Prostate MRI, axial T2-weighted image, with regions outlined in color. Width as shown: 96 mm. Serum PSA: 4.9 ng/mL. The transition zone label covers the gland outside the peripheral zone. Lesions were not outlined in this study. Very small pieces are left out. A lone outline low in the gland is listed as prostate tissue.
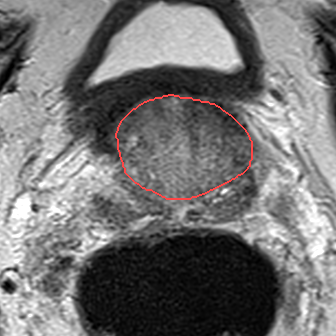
- Red: the transition zone (TZ).
Level: base.